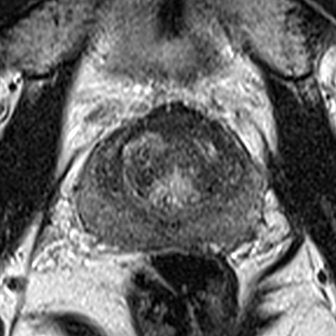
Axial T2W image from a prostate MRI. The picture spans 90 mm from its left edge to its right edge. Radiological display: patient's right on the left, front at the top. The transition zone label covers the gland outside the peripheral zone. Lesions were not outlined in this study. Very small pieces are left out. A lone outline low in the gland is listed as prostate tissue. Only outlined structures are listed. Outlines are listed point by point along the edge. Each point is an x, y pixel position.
- This slice is at the mid-gland.
- The peripheral zone is at outline (105, 139) (112, 141) (112, 170) (121, 188) (134, 204) (159, 216) (199, 211) (232, 194) (245, 174) (241, 143) (266, 179) (259, 222) (247, 234) (226, 241) (134, 246) (100, 236) (79, 205) (79, 177) (89, 155).
- Transition zone (TZ): outline (164, 105) (209, 112) (239, 142) (246, 175) (234, 195) (169, 217) (130, 203) (111, 171) (111, 136).
- The gland measures 50 mm transverse by 38 mm anteroposterior on this slice.